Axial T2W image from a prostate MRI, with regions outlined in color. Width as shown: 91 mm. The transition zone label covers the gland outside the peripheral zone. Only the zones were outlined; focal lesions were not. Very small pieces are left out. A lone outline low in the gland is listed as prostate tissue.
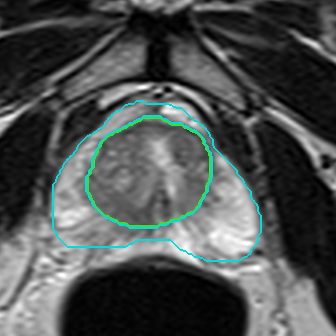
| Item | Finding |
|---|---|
| Cyan | peripheral zone |
| Green | transition zone (TZ) |
The peripheral zone is hyperintense to the transition zone.